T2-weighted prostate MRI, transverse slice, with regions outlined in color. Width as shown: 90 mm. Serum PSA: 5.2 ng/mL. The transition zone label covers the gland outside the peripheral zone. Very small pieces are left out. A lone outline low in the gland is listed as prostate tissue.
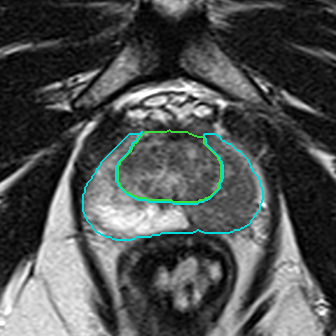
Cyan: the peripheral zone (PZ). Outlined in green: the transition zone (TZ).